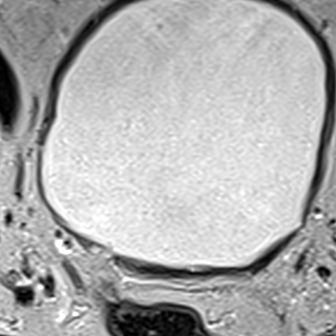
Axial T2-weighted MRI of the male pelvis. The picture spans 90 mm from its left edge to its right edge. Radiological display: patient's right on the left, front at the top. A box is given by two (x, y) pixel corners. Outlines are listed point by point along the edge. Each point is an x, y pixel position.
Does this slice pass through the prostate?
No. The slice lies above the base of the gland.